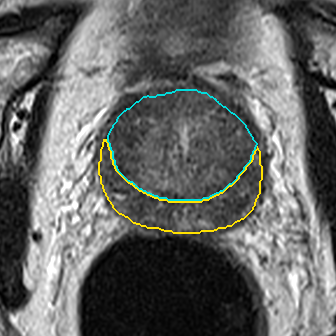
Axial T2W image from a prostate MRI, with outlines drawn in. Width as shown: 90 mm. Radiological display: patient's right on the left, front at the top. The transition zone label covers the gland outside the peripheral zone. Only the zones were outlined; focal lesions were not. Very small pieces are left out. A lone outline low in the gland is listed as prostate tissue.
{"yellow": "peripheral zone", "cyan": "transition zone (TZ)"}